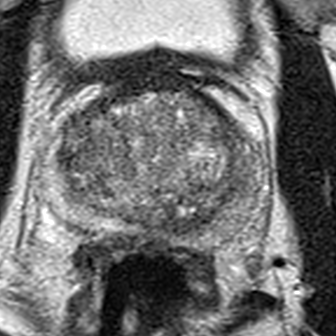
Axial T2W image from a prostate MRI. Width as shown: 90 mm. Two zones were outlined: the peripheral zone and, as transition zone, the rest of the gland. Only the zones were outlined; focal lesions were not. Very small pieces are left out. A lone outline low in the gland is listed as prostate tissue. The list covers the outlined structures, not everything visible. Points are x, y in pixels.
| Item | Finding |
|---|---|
| Level | mid-gland |
| Peripheral zone | (58, 189) |
| Transition zone (TZ) | (163, 157) |
| Transition zone share | about 70% of the gland's area |